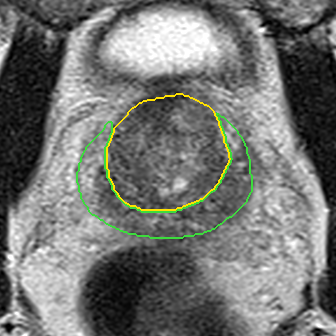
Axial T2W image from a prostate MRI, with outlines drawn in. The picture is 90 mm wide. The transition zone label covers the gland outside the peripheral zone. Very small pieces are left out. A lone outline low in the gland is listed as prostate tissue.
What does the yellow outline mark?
The transition zone.
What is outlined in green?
The peripheral zone (PZ).
The slice passes through the prostate at the base. The gland measures 48 mm transverse by 39 mm anteroposterior on this slice. The transition zone makes up about 60% of the gland's cross-section.